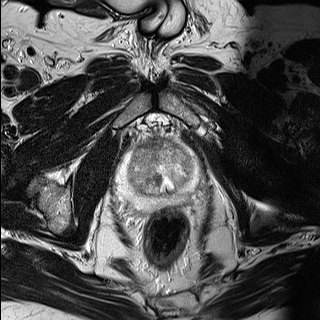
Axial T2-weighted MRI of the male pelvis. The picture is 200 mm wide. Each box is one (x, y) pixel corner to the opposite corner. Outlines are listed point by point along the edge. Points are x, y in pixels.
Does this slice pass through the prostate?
Yes.
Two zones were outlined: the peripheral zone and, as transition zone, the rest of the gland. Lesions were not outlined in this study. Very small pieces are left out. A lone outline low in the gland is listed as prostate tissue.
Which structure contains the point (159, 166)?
The transition zone.
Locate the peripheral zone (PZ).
Outline 183,144 199,157 202,167 200,185 194,195 178,205 156,210 139,209 128,203 116,188 116,172 120,161 131,148 133,157 129,167 129,177 136,190 146,195 167,195 174,192 190,174 191,161.